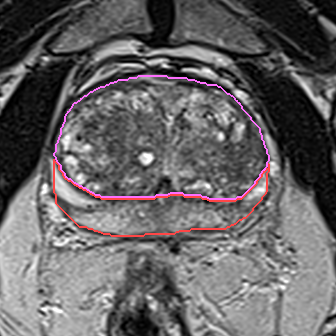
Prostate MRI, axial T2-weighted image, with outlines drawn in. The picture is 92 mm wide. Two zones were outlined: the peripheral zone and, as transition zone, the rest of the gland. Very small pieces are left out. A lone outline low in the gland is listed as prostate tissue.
- Red: the peripheral zone (PZ).
- Outlined in magenta: the transition zone.
The slice passes through the prostate at the mid-gland. On this slice the prostate is 59 mm wide and 44 mm front to back.